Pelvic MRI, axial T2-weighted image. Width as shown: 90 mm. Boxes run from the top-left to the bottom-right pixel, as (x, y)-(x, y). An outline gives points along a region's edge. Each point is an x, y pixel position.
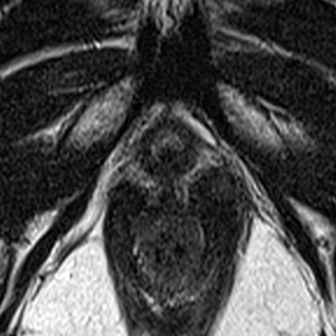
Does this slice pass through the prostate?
No. The slice lies below the apex of the gland.